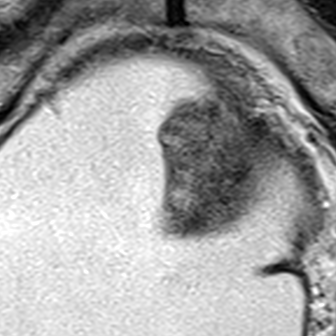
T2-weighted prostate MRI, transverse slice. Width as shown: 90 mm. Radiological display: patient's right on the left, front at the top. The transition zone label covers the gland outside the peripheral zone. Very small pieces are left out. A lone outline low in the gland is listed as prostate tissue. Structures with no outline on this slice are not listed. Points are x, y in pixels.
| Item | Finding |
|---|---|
| Level | base |
| Transition zone (TZ) | (209, 151) |